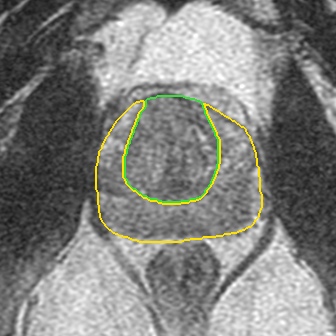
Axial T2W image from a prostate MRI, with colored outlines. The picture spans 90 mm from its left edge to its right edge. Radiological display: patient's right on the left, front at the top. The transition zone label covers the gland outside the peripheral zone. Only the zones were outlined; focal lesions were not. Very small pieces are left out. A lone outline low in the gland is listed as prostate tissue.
- Yellow: the peripheral zone.
- Green: the transition zone (TZ).
Level: mid-gland. The gland measures 45 mm transverse by 39 mm anteroposterior on this slice. About 40% of the gland's area here is transition zone.